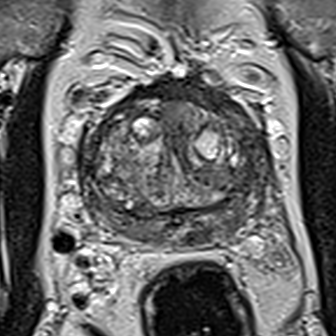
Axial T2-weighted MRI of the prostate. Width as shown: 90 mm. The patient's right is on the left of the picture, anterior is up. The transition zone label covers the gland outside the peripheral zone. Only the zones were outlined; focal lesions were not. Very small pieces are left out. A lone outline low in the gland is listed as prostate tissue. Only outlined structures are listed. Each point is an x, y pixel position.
Position of the peripheral zone (PZ): (208, 224). Transition zone: (164, 149). About 70% of the gland's area here is transition zone.